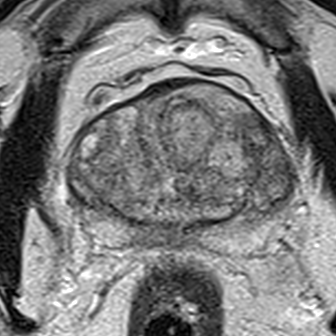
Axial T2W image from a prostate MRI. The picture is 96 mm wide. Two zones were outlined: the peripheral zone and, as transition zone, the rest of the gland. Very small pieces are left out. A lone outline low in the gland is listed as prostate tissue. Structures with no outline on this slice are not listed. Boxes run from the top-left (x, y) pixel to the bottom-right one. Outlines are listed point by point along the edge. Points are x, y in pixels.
- This slice is at the mid-gland.
- Position of the peripheral zone: outline 71,191 100,210 135,223 174,227 209,227 269,208 289,195 290,201 280,228 267,243 243,252 226,252 200,245 113,243 90,229 77,212.
- Position of the transition zone: box (68, 82) to (292, 227).